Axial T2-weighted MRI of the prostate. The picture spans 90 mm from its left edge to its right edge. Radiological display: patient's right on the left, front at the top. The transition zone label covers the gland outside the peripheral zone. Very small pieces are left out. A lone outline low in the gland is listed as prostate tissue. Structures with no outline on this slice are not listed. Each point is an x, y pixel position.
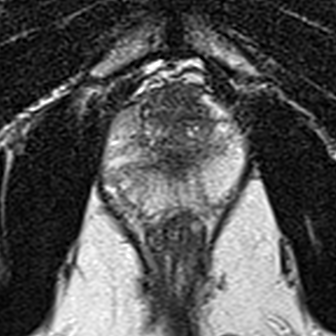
Peripheral zone (PZ): (139, 178). Transition zone: (177, 121). About 30% of the gland's area here is transition zone. The peripheral zone has higher T2 signal than the transition zone.